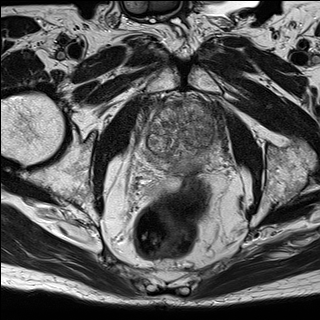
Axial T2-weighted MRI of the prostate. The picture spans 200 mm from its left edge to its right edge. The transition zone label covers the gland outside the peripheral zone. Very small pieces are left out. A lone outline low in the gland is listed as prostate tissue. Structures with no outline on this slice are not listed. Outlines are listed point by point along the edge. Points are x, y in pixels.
Peripheral zone (PZ): outline (215, 130) (219, 138) (218, 152) (207, 165) (201, 168) (183, 172) (163, 171) (154, 166) (145, 156) (144, 145) (146, 140) (153, 152) (164, 159) (179, 159) (194, 155) (202, 151) (211, 142). The transition zone (TZ) is at outline (177, 103) (192, 103) (205, 109) (212, 118) (215, 134) (211, 143) (195, 155) (163, 159) (153, 153) (145, 139) (156, 115). The gland measures 47 mm transverse by 43 mm anteroposterior on this slice.